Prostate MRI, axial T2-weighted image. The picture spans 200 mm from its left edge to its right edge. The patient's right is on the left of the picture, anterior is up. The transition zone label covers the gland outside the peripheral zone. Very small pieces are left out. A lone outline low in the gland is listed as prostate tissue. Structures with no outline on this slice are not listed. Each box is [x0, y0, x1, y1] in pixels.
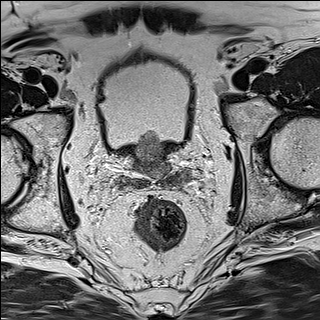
- Level: base.
- Transition zone (TZ): box [136, 132, 167, 175].